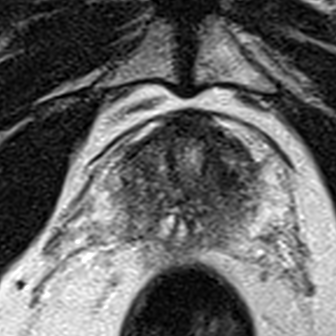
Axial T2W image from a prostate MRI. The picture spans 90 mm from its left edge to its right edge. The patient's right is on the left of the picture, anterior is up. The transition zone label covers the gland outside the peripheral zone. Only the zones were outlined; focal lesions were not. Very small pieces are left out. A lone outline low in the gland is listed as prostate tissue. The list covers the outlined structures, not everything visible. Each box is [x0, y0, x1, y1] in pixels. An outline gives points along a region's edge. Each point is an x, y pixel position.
- Position of the peripheral zone: outline 135,138 140,139 127,156 122,173 122,192 132,212 145,225 162,234 200,238 219,231 234,218 250,193 250,165 239,146 246,140 268,145 281,158 285,169 283,203 269,224 257,234 226,250 195,250 167,238 134,238 121,234 108,226 99,214 94,202 94,183 113,152.
- Transition zone (TZ): box [122, 117, 250, 238].
- The peripheral zone is hyperintense to the transition zone.